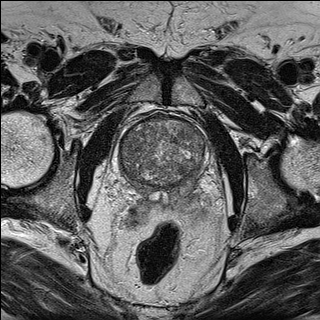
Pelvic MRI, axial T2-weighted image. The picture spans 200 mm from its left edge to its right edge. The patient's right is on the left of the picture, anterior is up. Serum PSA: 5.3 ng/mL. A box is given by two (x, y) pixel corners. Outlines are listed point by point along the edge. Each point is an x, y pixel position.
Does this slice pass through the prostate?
Yes.
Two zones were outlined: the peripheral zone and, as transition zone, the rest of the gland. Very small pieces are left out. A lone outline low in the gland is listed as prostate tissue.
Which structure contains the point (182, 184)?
The peripheral zone (PZ).
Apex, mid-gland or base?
Mid-gland.
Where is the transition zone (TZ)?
(162, 151).